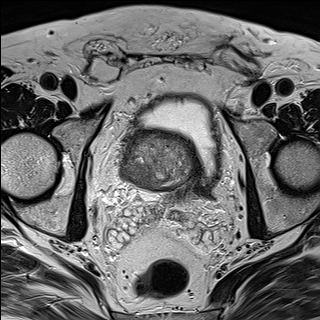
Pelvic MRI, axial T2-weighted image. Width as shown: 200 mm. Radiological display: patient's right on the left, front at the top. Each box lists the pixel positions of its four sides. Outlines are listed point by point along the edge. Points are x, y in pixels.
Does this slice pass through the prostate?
Yes.
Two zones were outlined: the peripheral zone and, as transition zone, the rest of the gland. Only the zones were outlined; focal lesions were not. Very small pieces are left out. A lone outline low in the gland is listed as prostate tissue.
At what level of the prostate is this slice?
Base.
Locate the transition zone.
(156, 161).